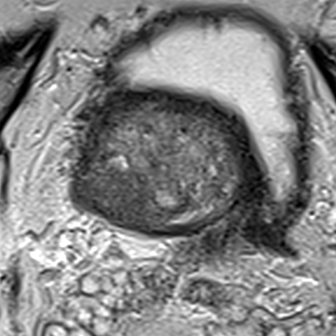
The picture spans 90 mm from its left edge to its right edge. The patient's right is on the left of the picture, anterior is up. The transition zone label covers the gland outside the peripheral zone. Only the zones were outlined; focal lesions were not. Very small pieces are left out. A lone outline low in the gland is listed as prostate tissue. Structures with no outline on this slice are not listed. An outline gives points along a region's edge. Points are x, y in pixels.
Findings: Axial T2-weighted MRI of the prostate. The slice passes through the prostate at the base. Position of the transition zone: outline (151, 97) (201, 108) (243, 146) (237, 196) (196, 234) (145, 234) (83, 196) (80, 161) (111, 109).